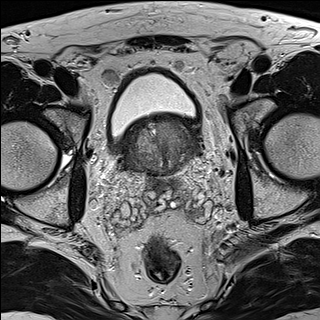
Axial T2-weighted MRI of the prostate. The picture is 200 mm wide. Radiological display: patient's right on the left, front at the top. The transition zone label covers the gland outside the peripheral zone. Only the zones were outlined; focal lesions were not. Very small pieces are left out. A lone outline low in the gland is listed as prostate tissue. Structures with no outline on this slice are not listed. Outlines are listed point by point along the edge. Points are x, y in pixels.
{"transition zone": "outline 160,116 182,120 197,141 194,158 171,175 150,175 139,169 128,152 135,129"}